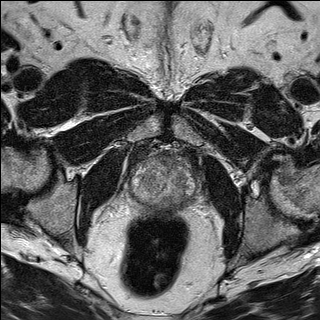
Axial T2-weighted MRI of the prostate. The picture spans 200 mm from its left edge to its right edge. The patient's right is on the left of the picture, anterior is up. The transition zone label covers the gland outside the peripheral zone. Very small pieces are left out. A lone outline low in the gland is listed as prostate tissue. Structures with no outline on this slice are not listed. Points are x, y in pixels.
- Position of the peripheral zone: (136, 203).
- The transition zone (TZ) is at (163, 182).
- The gland measures 45 mm transverse by 35 mm anteroposterior on this slice.
- The transition zone makes up about 90% of the gland's cross-section.